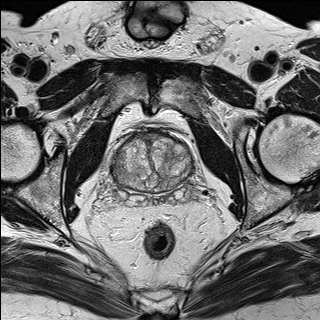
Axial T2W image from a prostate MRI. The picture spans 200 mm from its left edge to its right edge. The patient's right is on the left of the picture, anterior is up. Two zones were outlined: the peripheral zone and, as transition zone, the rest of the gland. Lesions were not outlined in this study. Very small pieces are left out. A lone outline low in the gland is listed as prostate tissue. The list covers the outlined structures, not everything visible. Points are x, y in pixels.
The transition zone is at (152, 162).